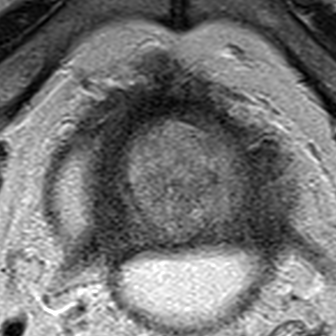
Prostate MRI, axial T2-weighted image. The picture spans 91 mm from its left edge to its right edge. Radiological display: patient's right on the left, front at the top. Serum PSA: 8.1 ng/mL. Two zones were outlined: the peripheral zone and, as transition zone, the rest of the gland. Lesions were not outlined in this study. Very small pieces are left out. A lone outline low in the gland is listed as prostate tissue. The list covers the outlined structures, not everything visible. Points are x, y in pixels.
The transition zone is at (182, 177).